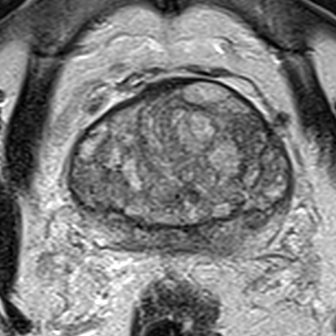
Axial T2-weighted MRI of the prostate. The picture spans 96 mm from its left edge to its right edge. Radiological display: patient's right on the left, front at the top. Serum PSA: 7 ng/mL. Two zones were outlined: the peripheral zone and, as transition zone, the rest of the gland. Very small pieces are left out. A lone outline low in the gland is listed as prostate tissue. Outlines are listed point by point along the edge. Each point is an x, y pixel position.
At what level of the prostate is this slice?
Mid-gland.
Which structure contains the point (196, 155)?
The transition zone (TZ).
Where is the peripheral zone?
Outline (287, 193) (283, 211) (272, 227) (248, 240) (223, 247) (126, 245) (101, 234) (81, 209) (82, 206) (100, 214) (118, 216) (146, 227) (218, 225) (257, 212) (275, 203).